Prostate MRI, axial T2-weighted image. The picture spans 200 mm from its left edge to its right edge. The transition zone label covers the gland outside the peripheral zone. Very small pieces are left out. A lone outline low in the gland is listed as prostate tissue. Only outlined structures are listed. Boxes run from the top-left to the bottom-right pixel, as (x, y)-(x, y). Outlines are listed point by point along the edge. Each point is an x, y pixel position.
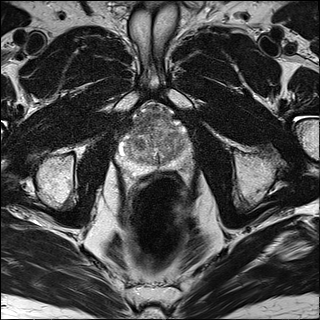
This slice is at the apex. Peripheral zone: outline (170, 121) (177, 121) (181, 123) (191, 140) (191, 155) (184, 165) (176, 170) (157, 171) (150, 175) (143, 176) (133, 176) (117, 165) (115, 161) (115, 152) (121, 139) (127, 135) (124, 143) (124, 151) (126, 155) (135, 162) (143, 165) (158, 165) (167, 163) (174, 159) (182, 149) (182, 142) (176, 128). Transition zone (TZ): box (124, 113)-(182, 165). The peripheral zone has higher T2 signal than the transition zone.